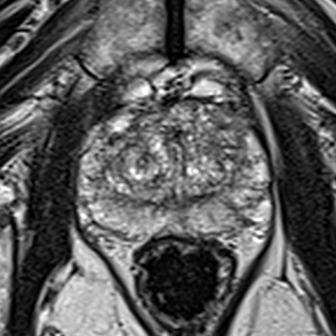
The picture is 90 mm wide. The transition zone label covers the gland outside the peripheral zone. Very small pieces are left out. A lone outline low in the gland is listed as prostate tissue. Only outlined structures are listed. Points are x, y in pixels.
- Axial T2-weighted MRI of the prostate.
- Peripheral zone (PZ): (102, 203).
- Transition zone: (186, 154).
- On this slice the prostate is 51 mm wide and 37 mm front to back.